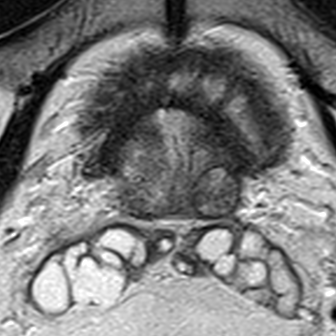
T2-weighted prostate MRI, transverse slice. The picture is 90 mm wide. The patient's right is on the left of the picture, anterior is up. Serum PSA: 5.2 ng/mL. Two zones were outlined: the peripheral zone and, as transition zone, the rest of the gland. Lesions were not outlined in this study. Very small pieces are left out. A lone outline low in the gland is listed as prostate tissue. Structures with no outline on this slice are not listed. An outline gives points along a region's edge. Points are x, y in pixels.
Findings: The slice passes through the prostate at the base. Position of the transition zone: outline 159,106 199,113 233,152 242,186 232,214 139,217 110,193 117,130.